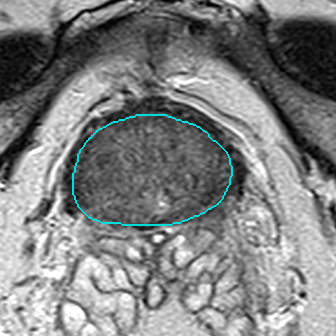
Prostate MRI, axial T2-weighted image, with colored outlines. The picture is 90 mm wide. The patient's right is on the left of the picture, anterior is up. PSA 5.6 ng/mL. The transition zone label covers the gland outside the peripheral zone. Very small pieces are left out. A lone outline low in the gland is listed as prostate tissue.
Outlines: Outlined in cyan: the transition zone (TZ).
Level: base.